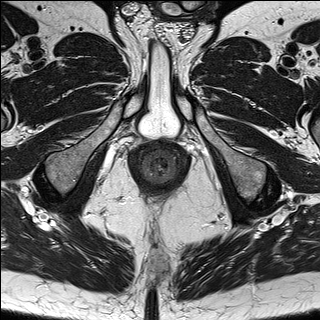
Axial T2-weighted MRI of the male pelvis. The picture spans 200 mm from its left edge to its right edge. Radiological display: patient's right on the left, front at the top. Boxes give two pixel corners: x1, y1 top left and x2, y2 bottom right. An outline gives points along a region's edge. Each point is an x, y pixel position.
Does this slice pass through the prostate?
This slice does not pass through the prostate. The slice is inferior to the prostate apex.